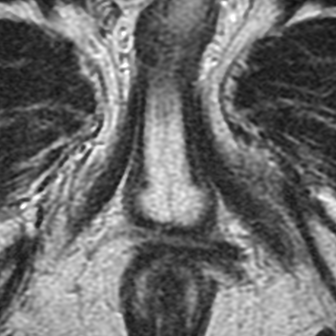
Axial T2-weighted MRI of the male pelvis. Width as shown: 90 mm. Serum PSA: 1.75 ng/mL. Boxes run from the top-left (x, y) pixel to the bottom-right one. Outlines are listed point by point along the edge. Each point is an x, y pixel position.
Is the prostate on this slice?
The prostate is not on this slice. The slice is inferior to the prostate apex.